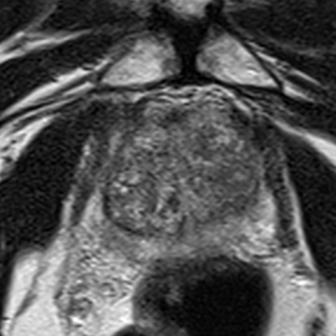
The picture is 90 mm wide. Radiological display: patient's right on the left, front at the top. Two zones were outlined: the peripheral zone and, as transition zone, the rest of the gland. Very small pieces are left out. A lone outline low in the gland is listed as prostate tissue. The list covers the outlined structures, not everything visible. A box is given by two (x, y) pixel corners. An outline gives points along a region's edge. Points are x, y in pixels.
Findings: T2-weighted prostate MRI, transverse slice. The peripheral zone (PZ) is at outline (260, 174) (268, 212) (251, 236) (227, 248) (186, 250) (144, 262) (114, 247) (98, 224) (98, 199) (104, 188) (114, 216) (140, 234) (164, 236) (211, 224) (231, 215) (247, 200). The transition zone is at box (105, 112)-(259, 236). The gland measures 46 mm transverse by 40 mm anteroposterior on this slice. About 75% of the gland's area here is transition zone.